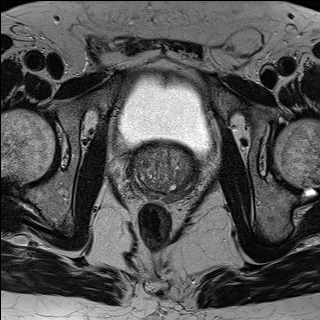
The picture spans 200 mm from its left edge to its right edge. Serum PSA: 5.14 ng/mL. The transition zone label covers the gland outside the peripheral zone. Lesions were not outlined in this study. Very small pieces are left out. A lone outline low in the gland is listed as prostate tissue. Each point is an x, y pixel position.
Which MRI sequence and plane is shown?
Prostate MRI, axial T2-weighted image.
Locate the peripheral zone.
(179, 191).
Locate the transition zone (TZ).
(160, 168).